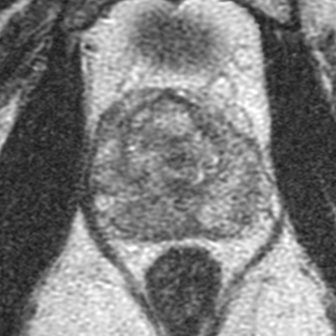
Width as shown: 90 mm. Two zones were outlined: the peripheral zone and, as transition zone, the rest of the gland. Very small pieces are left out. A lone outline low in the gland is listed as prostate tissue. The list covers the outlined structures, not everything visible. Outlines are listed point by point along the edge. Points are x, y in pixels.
- Prostate MRI, axial T2-weighted image.
- The slice passes through the prostate at the mid-gland.
- The peripheral zone (PZ) is at outline (138, 88) (162, 91) (126, 131) (124, 158) (143, 187) (175, 203) (192, 203) (214, 194) (231, 172) (231, 154) (225, 140) (180, 91) (220, 95) (241, 110) (261, 140) (272, 170) (269, 205) (251, 232) (242, 237) (135, 241) (118, 237) (105, 225) (91, 197) (97, 129) (114, 104).
- Position of the transition zone: outline (163, 87) (182, 91) (232, 153) (227, 185) (193, 204) (145, 191) (123, 159) (125, 130).
- The gland measures 48 mm transverse by 41 mm anteroposterior on this slice.
- The transition zone makes up about 35% of the gland's cross-section.